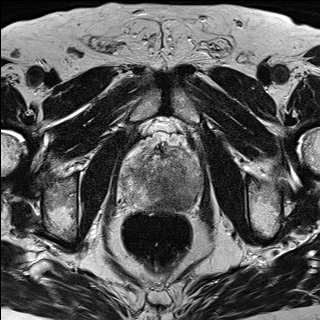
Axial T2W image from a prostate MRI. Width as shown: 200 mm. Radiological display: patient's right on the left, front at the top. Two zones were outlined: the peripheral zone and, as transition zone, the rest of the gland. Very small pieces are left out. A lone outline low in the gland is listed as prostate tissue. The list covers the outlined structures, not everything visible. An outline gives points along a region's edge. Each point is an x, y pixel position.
The peripheral zone is at outline (146, 145) (153, 145) (153, 151) (139, 172) (141, 187) (151, 195) (160, 195) (173, 193) (185, 184) (183, 168) (167, 154) (169, 145) (188, 153) (203, 176) (195, 203) (170, 212) (141, 210) (127, 204) (120, 191) (121, 166) (130, 150). The transition zone (TZ) is at outline (157, 147) (166, 147) (167, 153) (183, 167) (185, 185) (174, 193) (150, 195) (141, 188) (139, 171). The transition zone makes up about 35% of the gland's cross-section.